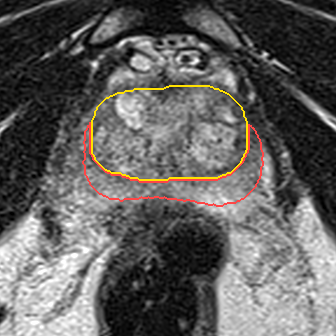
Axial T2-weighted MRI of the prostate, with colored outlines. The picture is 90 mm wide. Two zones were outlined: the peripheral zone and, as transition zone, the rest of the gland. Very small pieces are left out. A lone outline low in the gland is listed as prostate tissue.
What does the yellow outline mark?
The transition zone.
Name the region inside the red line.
The peripheral zone.
On this slice the prostate is 49 mm wide and 33 mm front to back. The transition zone makes up about 70% of the gland's cross-section.